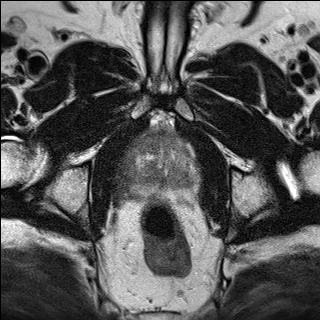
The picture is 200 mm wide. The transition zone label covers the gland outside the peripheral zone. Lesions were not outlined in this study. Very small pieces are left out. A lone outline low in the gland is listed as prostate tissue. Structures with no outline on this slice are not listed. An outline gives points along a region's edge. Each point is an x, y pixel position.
- Axial T2-weighted MRI of the prostate.
- Level: apex.
- The outlined prostate tissue is at outline (153, 128) (179, 134) (192, 147) (198, 175) (191, 186) (147, 187) (126, 177) (122, 162) (129, 148) (142, 134).